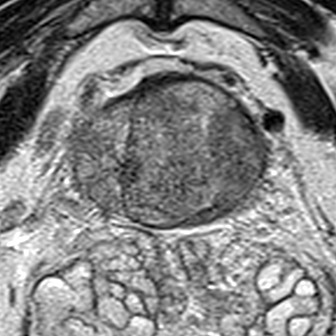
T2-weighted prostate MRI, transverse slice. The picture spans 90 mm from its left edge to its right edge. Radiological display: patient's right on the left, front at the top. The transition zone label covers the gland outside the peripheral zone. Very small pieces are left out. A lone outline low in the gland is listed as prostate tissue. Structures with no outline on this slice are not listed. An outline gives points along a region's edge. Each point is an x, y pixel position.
Findings: Transition zone: outline (187, 80) (226, 89) (253, 123) (263, 160) (249, 189) (220, 215) (173, 226) (118, 215) (88, 196) (72, 167) (81, 128) (123, 96).